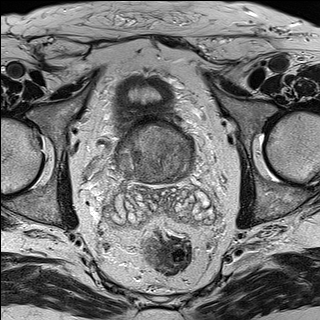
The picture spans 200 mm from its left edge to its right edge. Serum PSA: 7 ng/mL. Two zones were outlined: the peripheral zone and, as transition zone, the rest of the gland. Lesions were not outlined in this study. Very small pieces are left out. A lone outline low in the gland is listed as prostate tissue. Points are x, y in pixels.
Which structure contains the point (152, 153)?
The transition zone.
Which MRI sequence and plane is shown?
Prostate MRI, axial T2-weighted image.